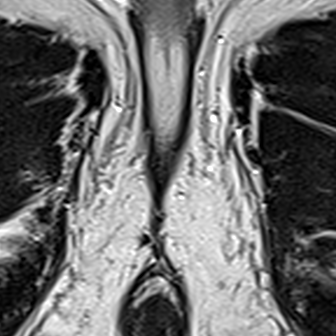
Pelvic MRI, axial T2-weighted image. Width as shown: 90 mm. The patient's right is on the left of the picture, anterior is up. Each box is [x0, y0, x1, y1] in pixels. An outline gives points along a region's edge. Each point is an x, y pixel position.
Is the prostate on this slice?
No. The slice is inferior to the prostate apex.